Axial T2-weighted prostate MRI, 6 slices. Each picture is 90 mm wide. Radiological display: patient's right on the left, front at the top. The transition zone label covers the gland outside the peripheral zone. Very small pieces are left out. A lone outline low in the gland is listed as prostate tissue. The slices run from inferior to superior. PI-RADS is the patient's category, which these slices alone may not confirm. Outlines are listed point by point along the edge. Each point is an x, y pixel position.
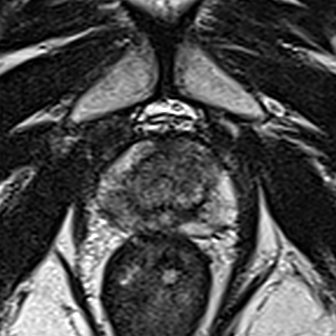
Picture 1, mid-gland. Transition zone (TZ): outline 165,137 193,144 206,187 203,202 192,212 139,214 124,199 124,182.
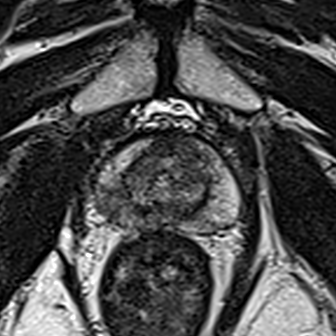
Picture 2, mid-gland. Transition zone (TZ): outline 169,133 193,141 208,190 191,214 145,214 127,195 125,174.
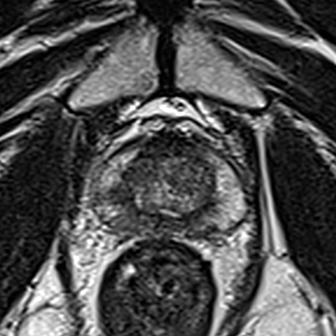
Picture 3, mid-gland. The transition zone (TZ) is at outline 165,136 198,141 216,173 211,198 182,217 144,213 125,187 137,144.
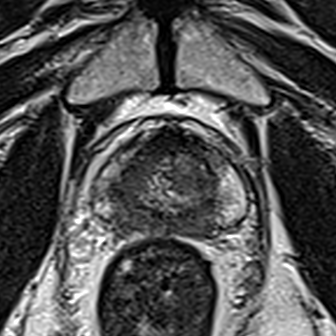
Picture 4, mid-gland. Transition zone (TZ): outline 165,129 208,145 218,193 186,215 144,215 116,193 137,147.
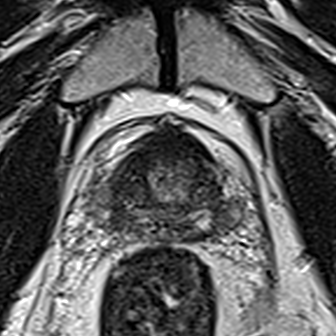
Picture 5, base. Transition zone (TZ): outline 148,135 180,135 198,144 220,182 215,200 188,212 161,212 120,200 113,184 131,160 127,154.
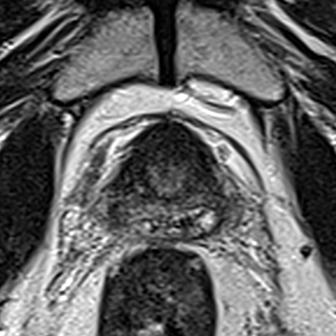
Picture 6, base. Transition zone (TZ): outline 161,125 182,128 203,142 226,186 222,208 145,205 118,191 110,194 115,168 141,135.
- At its widest the gland measures about 42 mm transverse by 29 mm anteroposterior.
- The transition zone accounts for about 50% of the outlined gland volume.
- The peripheral zone accounts for about 50% of the outlined gland volume.
- Assessment category: PI-RADS 3 (equivocal for clinically significant cancer).